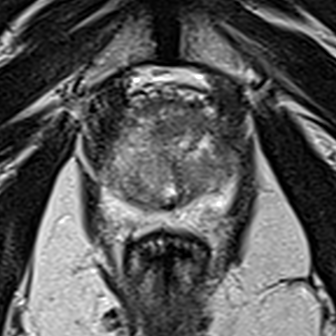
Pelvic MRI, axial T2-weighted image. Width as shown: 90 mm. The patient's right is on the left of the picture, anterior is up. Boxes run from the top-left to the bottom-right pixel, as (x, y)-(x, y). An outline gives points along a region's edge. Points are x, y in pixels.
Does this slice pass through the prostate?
Yes.
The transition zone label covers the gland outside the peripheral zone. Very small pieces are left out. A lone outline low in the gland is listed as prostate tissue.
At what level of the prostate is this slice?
Apex.
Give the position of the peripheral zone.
Outline (240, 170) (243, 182) (234, 205) (224, 216) (212, 221) (151, 221) (119, 227) (103, 215) (104, 182) (146, 206) (171, 209) (192, 202) (211, 188) (218, 188).
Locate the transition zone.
Outline (164, 100) (214, 113) (242, 169) (189, 205) (155, 211) (114, 191) (101, 173) (123, 122).